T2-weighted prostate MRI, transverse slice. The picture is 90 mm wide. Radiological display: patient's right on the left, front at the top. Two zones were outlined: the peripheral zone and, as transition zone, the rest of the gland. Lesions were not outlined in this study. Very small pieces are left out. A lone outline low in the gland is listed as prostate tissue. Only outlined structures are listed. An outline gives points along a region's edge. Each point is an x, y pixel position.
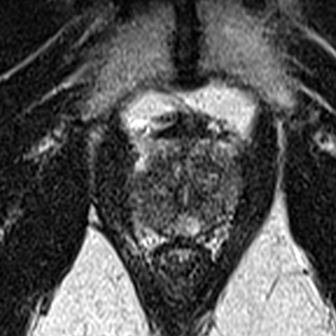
{"peripheral zone (PZ)": "outline 154,146 180,147 165,153 154,168 156,191 165,202 176,207 197,206 211,199 219,189 221,166 217,157 204,147 216,146 228,153 238,168 238,198 231,210 212,227 185,238 166,237 140,220 130,203 130,182 135,163", "transition zone (TZ)": "outline 182,145 202,145 222,165 218,194 195,208 168,205 153,187 158,157", "transition zone share": "about 40% of the gland's area"}